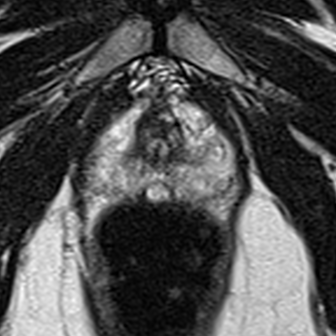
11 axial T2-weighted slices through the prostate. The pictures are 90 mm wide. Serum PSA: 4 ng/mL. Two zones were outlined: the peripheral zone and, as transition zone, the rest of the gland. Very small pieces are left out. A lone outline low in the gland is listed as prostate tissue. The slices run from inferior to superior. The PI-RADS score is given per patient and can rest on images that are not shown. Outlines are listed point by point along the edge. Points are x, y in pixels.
Picture 1, apex. The peripheral zone is at outline 140,101 151,104 138,125 138,144 143,158 157,171 172,170 184,148 169,101 195,103 233,139 238,146 236,171 214,196 207,201 148,201 129,194 99,194 91,188 86,180 89,148 120,110.
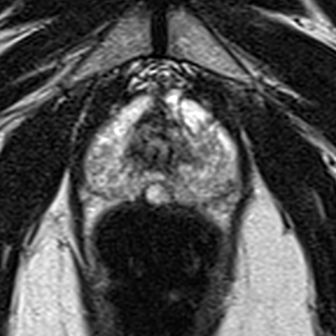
Picture 2, apex. The peripheral zone is at outline 147,89 191,92 220,116 242,148 235,190 210,205 89,195 84,143, leaving out outline 157,100 168,106 168,115 187,142 186,159 165,173 146,171 128,155 133,127.
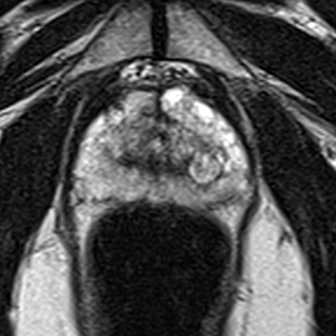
Picture 3, apex. Position of the peripheral zone: outline 147,86 190,88 227,117 251,161 243,196 225,207 174,207 72,195 81,134 105,107, leaving out outline 149,111 181,123 208,146 188,160 182,176 137,172 118,158 116,136.
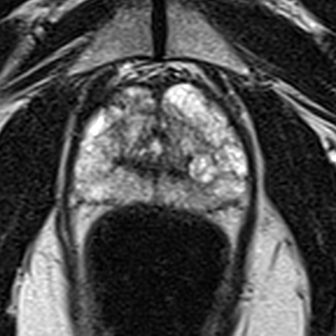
Picture 4, mid-gland. The peripheral zone is at outline 159,83 189,83 225,110 248,162 236,204 188,214 157,200 76,197 74,157 92,112 125,88, leaving out outline 147,111 178,117 204,141 183,179 159,181 114,165 111,139 116,130.
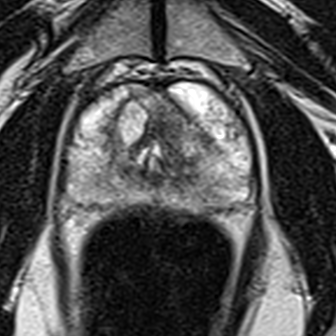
Picture 5, mid-gland. Peripheral zone: outline 174,82 210,85 237,114 252,150 247,198 235,208 197,208 160,197 107,208 79,205 65,180 70,139 82,113 121,84 149,90 120,113 107,132 107,156 117,172 136,185 169,187 201,166 212,142 161,90.
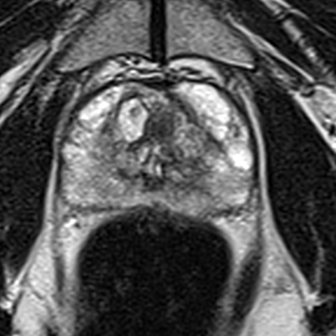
Picture 6, mid-gland. Peripheral zone: outline 118,82 130,83 100,137 100,151 113,175 136,185 170,185 204,168 217,153 217,144 194,126 171,84 209,82 228,96 247,124 252,139 249,199 232,213 210,217 152,208 87,210 68,203 61,194 61,145 77,113 101,89.
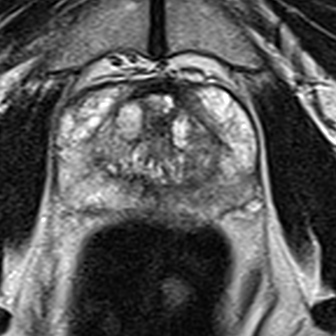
Picture 7, mid-gland. Peripheral zone: outline 110,84 126,84 128,89 96,137 96,158 105,173 153,189 203,185 212,176 224,146 221,139 196,119 184,96 190,85 217,87 242,103 259,139 261,180 250,202 223,215 163,213 152,208 109,208 90,213 64,203 54,173 61,113 82,92.
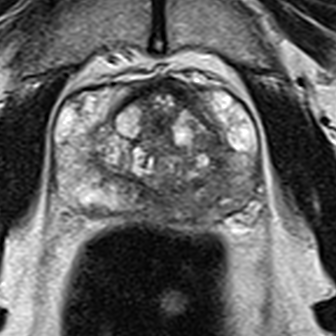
Picture 8, mid-gland. Position of the peripheral zone: outline 134,84 142,88 94,132 94,160 153,194 196,185 221,165 224,151 214,127 192,110 191,98 197,87 225,89 242,103 259,136 259,182 242,208 216,222 185,222 130,209 89,217 63,200 54,187 54,131 61,110 83,89.
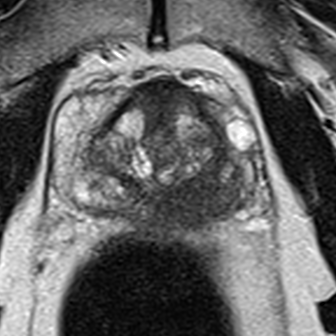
Picture 9, base. Peripheral zone: outline 101,89 135,90 103,123 93,144 96,162 114,180 139,196 159,199 179,199 203,185 222,161 222,141 203,109 204,99 234,111 254,131 257,183 252,196 227,220 187,227 91,217 69,206 54,187 54,124 70,99.
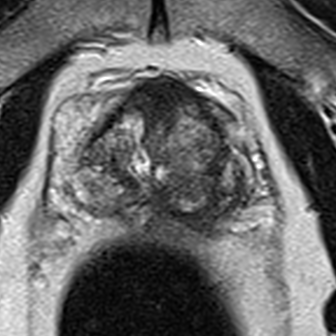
Picture 10, base. The peripheral zone is at outline 127,89 134,90 128,103 91,149 96,167 133,192 175,213 200,213 211,208 221,198 231,178 231,156 201,99 203,96 228,112 245,141 250,163 247,198 224,231 207,234 185,222 159,215 91,217 54,189 49,179 49,160 58,109 76,96 101,96.
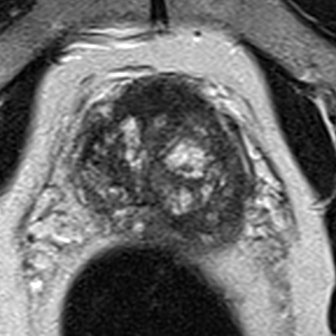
Picture 11, base. Position of the transition zone (TZ): outline 122,115 184,115 224,139 238,178 238,214 224,238 197,245 129,236 79,202 72,168 91,132.
Summary: Largest cross-section: about 55 x 38 mm (transverse x anteroposterior). The transition zone accounts for about 40% of the outlined gland volume. About 60% of the outlined gland is peripheral zone. PI-RADS 3: equivocal for clinically significant cancer.